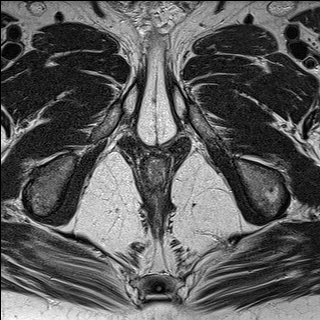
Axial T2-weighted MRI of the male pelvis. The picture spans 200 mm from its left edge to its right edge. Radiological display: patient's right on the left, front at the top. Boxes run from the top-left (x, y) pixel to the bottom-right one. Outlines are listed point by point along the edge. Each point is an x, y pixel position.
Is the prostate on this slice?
The prostate is not on this slice. The slice lies below the apex of the gland.